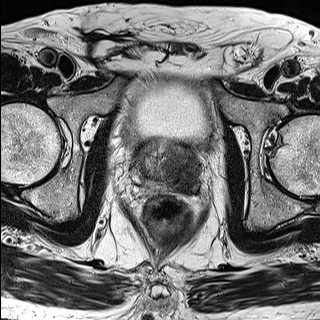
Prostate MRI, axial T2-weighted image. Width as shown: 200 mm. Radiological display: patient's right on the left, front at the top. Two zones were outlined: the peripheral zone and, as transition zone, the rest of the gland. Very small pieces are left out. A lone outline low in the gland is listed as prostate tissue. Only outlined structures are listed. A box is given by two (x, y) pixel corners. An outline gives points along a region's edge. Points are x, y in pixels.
Findings: Position of the peripheral zone (PZ): outline (191, 154) (197, 160) (198, 178) (200, 183) (199, 190) (193, 195) (186, 195) (180, 192) (170, 192) (164, 190) (158, 191) (150, 189) (135, 183) (131, 177) (131, 168) (138, 158) (143, 172) (150, 179) (158, 182) (172, 180) (178, 177) (187, 168) (190, 162). Position of the transition zone: box (138, 141)-(191, 182). On this slice the prostate is 44 mm wide and 34 mm front to back. About 60% of the gland's area here is transition zone.